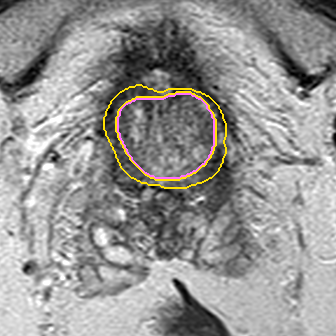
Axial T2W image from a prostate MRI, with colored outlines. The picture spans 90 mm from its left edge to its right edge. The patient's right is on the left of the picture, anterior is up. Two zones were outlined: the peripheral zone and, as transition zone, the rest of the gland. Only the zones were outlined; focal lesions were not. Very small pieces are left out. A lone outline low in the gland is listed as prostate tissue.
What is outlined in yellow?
The peripheral zone (PZ).
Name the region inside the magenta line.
The transition zone.
On this slice the prostate is 33 mm wide and 28 mm front to back. The transition zone makes up about 65% of the gland's cross-section.